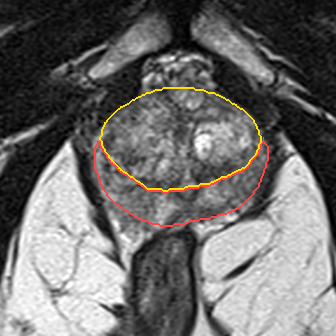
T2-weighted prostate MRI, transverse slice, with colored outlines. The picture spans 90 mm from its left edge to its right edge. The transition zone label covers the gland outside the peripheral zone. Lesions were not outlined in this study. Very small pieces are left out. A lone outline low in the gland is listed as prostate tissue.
Outlines: Outlined in red: the peripheral zone. The yellow line outlines the transition zone.
About 65% of the gland's area here is transition zone.